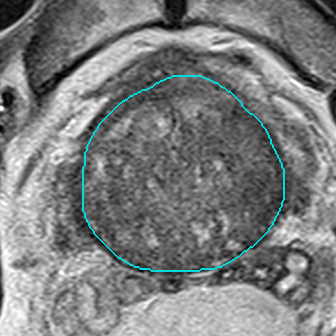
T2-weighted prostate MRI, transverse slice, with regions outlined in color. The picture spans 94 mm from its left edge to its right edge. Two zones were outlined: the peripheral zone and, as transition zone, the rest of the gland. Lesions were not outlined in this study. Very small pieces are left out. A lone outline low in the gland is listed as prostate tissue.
The cyan line outlines the transition zone.